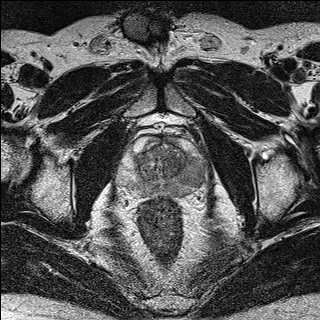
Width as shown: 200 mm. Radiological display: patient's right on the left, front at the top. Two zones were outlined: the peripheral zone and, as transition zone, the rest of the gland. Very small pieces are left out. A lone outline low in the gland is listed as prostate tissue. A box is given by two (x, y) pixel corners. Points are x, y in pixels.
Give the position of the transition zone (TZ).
Box (135, 142)-(185, 182).
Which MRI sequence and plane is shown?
Axial T2-weighted MRI of the prostate.
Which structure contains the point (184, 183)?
The peripheral zone (PZ).
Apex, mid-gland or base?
Mid-gland.